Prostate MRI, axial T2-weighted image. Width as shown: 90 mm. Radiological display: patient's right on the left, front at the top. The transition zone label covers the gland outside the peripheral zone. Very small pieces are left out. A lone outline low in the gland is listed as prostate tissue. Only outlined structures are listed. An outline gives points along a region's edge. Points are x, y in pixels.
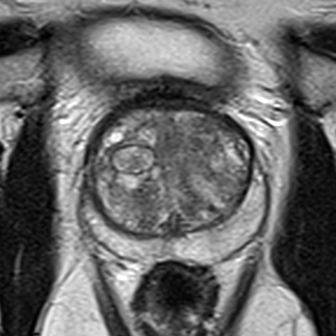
The slice passes through the prostate at the mid-gland. The peripheral zone (PZ) is at outline 258,159 268,192 259,229 238,251 218,261 131,259 105,247 86,223 81,207 84,190 95,198 103,218 130,235 178,235 208,226 238,208. Transition zone (TZ): outline 150,102 192,102 227,116 252,141 258,158 233,214 179,235 129,235 103,219 84,188 88,165 114,119. On this slice the prostate is 50 mm wide and 43 mm front to back. The peripheral zone is hyperintense to the transition zone.